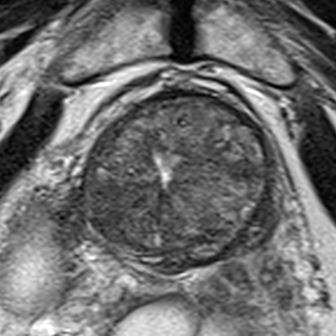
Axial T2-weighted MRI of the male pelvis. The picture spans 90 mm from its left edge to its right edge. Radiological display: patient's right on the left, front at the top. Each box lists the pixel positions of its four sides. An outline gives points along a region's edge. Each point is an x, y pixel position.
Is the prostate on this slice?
Yes.
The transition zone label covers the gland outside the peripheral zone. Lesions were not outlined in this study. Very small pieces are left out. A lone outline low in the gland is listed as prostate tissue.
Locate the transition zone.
Box left=93, top=96, right=266, bottom=262.